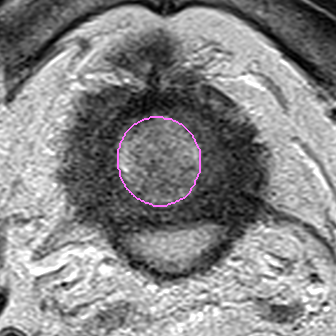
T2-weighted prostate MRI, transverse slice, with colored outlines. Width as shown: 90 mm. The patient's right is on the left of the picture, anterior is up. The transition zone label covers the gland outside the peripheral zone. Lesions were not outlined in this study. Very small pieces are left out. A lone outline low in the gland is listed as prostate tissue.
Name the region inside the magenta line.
The transition zone (TZ).